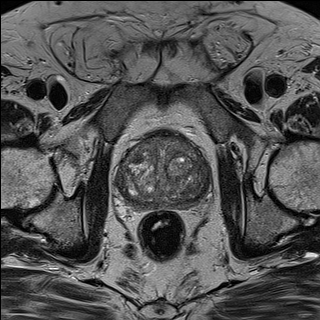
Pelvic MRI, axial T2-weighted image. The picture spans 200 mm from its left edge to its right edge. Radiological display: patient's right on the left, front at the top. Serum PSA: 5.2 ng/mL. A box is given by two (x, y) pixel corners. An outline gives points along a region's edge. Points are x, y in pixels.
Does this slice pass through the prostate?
Yes.
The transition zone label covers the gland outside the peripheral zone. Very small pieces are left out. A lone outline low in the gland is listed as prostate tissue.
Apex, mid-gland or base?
Mid-gland.
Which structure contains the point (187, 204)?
The peripheral zone (PZ).
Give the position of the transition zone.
Box (117, 135)-(207, 203).